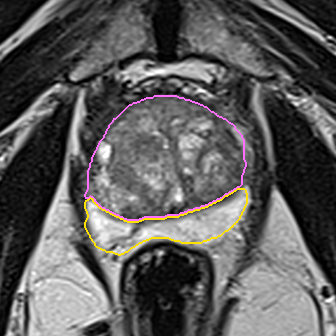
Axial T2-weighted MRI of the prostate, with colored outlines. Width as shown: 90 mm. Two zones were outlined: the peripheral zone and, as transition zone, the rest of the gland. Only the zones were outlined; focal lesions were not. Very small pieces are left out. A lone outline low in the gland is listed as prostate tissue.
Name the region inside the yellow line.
The peripheral zone.
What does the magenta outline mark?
The transition zone.
The transition zone makes up about 75% of the gland's cross-section. The peripheral zone has higher T2 signal than the transition zone.